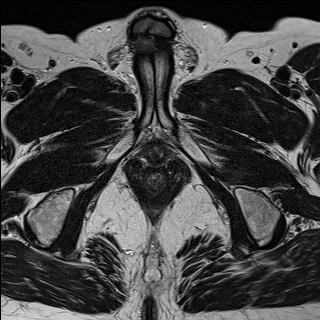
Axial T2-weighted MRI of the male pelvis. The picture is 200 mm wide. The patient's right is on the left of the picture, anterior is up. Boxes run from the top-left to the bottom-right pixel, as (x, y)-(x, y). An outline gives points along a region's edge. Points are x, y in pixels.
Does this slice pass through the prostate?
The prostate is not on this slice. The slice lies below the apex of the gland.